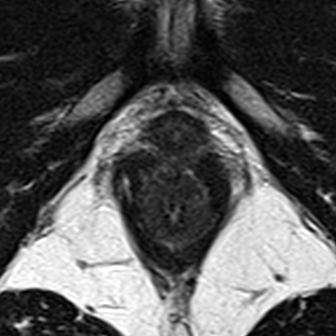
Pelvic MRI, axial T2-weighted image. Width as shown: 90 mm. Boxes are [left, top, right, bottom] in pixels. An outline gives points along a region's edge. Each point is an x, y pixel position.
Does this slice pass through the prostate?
No. The slice lies below the apex of the gland.